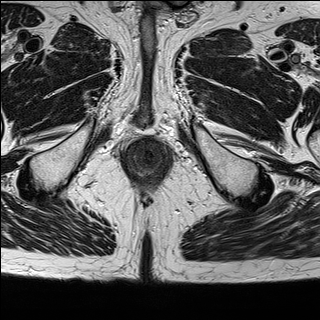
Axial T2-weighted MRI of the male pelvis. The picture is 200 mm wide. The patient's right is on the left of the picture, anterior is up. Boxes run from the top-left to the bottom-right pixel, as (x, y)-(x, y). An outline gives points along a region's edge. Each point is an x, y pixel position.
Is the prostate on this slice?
This slice does not pass through the prostate. The slice lies below the apex of the gland.